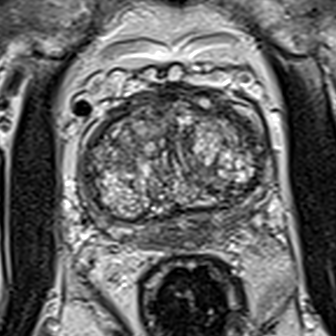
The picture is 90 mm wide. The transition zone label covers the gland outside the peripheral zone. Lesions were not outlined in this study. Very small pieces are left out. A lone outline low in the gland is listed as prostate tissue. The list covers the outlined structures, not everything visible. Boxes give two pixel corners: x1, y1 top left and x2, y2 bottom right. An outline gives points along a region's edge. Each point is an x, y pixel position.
T2-weighted prostate MRI, transverse slice. The slice passes through the prostate at the mid-gland. Position of the peripheral zone (PZ): outline 106,119 107,127 91,155 88,173 101,202 114,214 127,221 136,221 157,214 207,212 244,197 261,166 257,138 266,155 266,192 259,208 230,237 191,251 148,247 110,235 84,211 77,181 82,149 91,140 91,133. Position of the transition zone: box x1=88 y1=88 x2=261 y2=221. The gland measures 51 mm transverse by 44 mm anteroposterior on this slice.